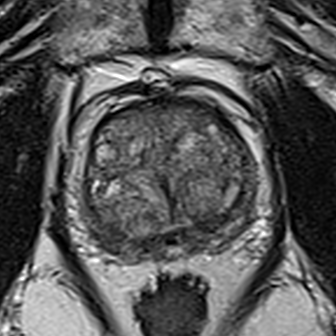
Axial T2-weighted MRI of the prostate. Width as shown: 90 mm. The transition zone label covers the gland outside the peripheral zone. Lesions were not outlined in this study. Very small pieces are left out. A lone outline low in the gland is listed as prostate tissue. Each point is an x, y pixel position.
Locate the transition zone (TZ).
(164, 170).